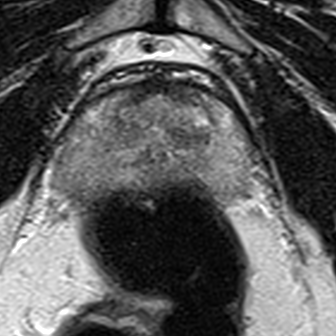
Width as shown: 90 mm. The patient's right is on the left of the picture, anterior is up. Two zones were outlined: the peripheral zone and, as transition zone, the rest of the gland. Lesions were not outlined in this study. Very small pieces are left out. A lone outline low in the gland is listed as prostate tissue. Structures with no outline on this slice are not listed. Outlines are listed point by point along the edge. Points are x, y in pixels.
{"study": "Axial T2W image from a prostate MRI", "level": "mid-gland", "peripheral zone (PZ)": "outline (194, 85) (224, 99) (248, 128) (255, 180) (245, 197) (220, 199) (199, 183) (166, 183) (156, 190) (104, 190) (92, 197) (73, 198) (52, 184) (50, 176) (81, 109) (127, 87) (138, 86) (138, 94) (112, 132) (114, 144) (126, 159) (140, 166) (165, 166) (205, 152) (215, 137) (215, 127)", "transition zone (TZ)": "outline (149, 80) (194, 83) (217, 126) (207, 153) (139, 168) (115, 152) (112, 125)", "gland size": "55 x 31 mm (transverse x anteroposterior)", "transition zone share": "about 35% of the gland's area"}